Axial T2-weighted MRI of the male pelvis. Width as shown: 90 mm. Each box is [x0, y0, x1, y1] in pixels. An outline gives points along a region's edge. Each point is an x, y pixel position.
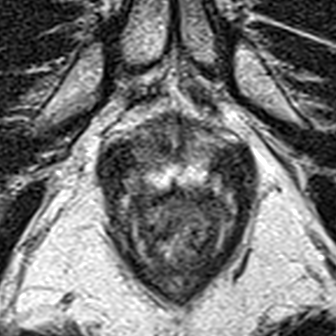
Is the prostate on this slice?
This slice does not pass through the prostate. The slice is inferior to the prostate apex.